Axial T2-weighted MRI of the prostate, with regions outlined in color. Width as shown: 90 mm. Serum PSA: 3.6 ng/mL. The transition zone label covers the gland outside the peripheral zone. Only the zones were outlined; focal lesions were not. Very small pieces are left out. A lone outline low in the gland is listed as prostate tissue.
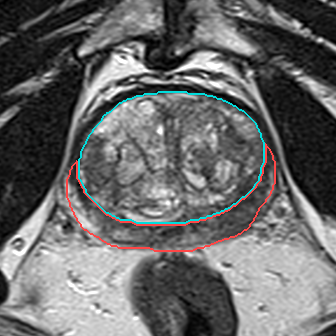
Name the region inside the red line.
The peripheral zone.
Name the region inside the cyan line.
The transition zone (TZ).